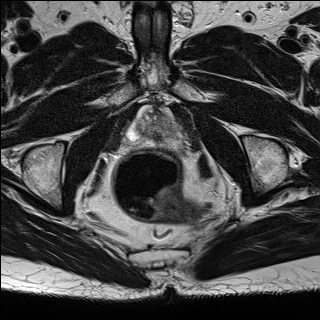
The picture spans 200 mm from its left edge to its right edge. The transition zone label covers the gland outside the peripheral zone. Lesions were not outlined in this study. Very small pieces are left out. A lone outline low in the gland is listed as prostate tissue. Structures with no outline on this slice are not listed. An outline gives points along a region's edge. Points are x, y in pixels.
Findings: Prostate MRI, axial T2-weighted image. The peripheral zone (PZ) is at outline 145,104 163,106 172,112 185,141 183,151 128,146 126,134, with a gap at outline 149,110 165,113 172,118 177,129 174,138 151,138 139,130 138,124 142,115. The transition zone is at outline 149,110 165,113 172,118 177,129 174,138 151,138 139,130 138,124 142,115. The transition zone makes up about 40% of the gland's cross-section. The peripheral zone has higher T2 signal than the transition zone.